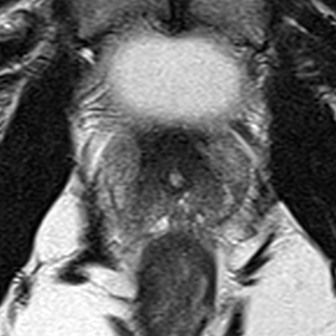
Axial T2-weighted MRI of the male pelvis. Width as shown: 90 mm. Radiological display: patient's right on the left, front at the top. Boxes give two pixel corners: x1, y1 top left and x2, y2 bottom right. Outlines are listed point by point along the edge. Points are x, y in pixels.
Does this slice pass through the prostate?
Yes.
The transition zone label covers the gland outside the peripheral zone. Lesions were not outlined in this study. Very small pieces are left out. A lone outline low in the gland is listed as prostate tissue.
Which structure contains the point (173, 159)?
The transition zone (TZ).
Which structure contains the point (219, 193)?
The peripheral zone (PZ).